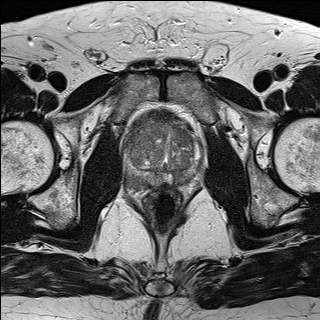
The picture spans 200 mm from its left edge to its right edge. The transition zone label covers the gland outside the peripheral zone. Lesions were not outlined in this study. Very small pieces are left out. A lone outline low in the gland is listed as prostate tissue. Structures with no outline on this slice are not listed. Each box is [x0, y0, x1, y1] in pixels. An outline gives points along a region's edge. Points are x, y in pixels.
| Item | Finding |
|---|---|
| Study | Axial T2W image from a prostate MRI |
| Peripheral zone | outline 193,134 202,145 202,159 198,169 190,178 161,188 137,188 126,181 123,174 123,160 129,141 132,159 139,166 155,170 174,169 185,165 192,158 195,150 |
| Transition zone | box [129, 112, 195, 170] |
| Gland size | 49 x 48 mm (transverse x anteroposterior) |
| Transition zone share | about 65% of the gland's area |